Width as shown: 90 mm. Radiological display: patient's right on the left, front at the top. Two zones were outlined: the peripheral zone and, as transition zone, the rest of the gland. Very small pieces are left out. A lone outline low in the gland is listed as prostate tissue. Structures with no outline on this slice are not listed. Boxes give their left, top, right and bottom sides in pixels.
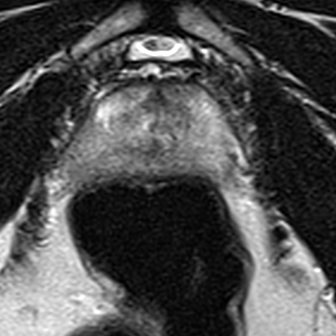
{"study": "Prostate MRI, axial T2-weighted image", "level": "apex", "peripheral zone (PZ)": "box left=71, top=85, right=232, bottom=178", "transition zone": "box left=122, top=94, right=191, bottom=156", "gland size": "43 x 25 mm (transverse x anteroposterior)", "transition zone share": "about 25% of the gland's area"}